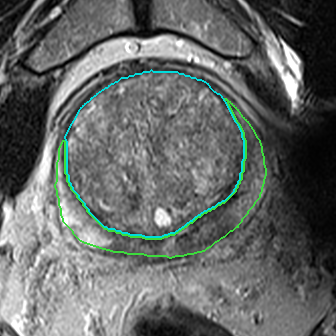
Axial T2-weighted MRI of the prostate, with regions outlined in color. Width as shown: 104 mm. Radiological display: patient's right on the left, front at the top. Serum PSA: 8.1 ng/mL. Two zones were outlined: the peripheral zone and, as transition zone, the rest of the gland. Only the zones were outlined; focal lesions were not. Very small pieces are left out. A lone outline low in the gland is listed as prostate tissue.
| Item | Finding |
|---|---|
| Green | peripheral zone (PZ) |
| Cyan | transition zone (TZ) |
The slice passes through the prostate at the mid-gland. The gland measures 66 mm transverse by 59 mm anteroposterior on this slice.